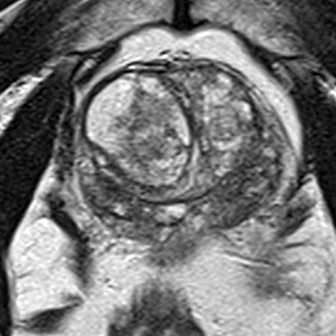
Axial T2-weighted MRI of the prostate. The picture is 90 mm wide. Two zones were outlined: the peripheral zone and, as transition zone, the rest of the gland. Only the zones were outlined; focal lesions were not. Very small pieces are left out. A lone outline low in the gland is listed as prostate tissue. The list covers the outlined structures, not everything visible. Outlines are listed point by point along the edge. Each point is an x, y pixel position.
- Level: mid-gland.
- Peripheral zone (PZ): outline 251,92 257,92 269,108 279,141 279,162 269,189 251,210 205,232 156,239 119,225 88,197 76,164 76,141 82,135 102,175 119,192 141,204 183,204 216,190 250,161 258,147 260,117.
- Position of the transition zone: outline 161,64 234,71 262,116 252,163 184,206 140,206 117,194 77,132 107,81.
- On this slice the prostate is 54 mm wide and 46 mm front to back.